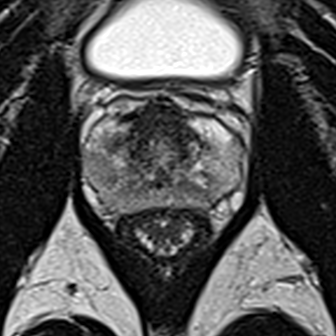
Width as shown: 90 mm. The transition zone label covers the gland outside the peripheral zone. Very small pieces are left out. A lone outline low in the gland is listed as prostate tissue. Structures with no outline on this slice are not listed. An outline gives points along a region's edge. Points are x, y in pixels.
Findings: Axial T2-weighted MRI of the prostate. Level: mid-gland. Peripheral zone (PZ): outline 190,114 216,120 231,133 241,156 241,180 236,190 207,209 162,207 131,214 110,211 98,199 84,171 84,154 96,130 121,118 126,128 126,158 133,170 144,181 160,186 179,178 198,159 201,143 182,124. The transition zone (TZ) is at outline 154,105 189,114 183,123 202,142 197,164 161,187 132,171 119,117. The gland measures 42 mm transverse by 29 mm anteroposterior on this slice. The peripheral zone is hyperintense to the transition zone.